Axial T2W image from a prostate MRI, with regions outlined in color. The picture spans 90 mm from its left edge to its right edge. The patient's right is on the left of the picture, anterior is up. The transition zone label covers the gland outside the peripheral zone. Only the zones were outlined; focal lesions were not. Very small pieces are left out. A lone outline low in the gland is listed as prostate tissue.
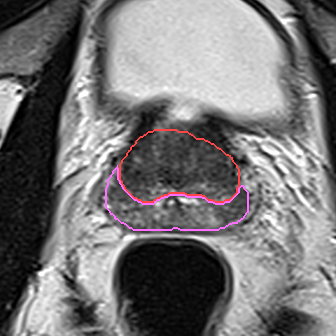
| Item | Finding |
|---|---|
| Magenta | peripheral zone (PZ) |
| Red | transition zone (TZ) |
Level: base. The gland measures 39 mm transverse by 28 mm anteroposterior on this slice. The transition zone makes up about 60% of the gland's cross-section. The peripheral zone is hyperintense to the transition zone.